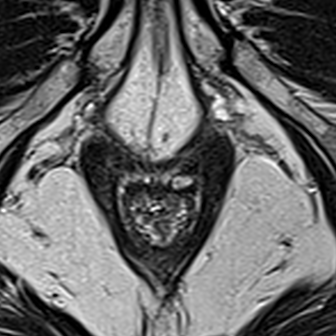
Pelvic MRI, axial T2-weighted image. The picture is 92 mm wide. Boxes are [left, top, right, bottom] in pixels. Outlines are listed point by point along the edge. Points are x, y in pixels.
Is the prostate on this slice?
No. The slice lies below the apex of the gland.